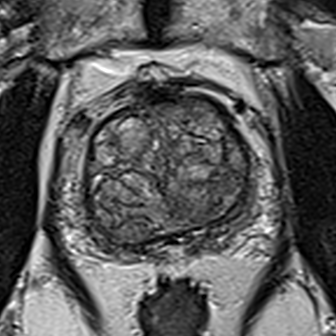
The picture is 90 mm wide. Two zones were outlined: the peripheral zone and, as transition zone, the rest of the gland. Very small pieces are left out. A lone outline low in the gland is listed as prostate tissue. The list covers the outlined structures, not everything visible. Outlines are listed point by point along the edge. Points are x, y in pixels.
Findings: Prostate MRI, axial T2-weighted image. Position of the transition zone (TZ): outline (170, 89) (201, 95) (235, 121) (253, 162) (247, 191) (226, 220) (196, 238) (125, 247) (88, 212) (90, 134) (122, 104).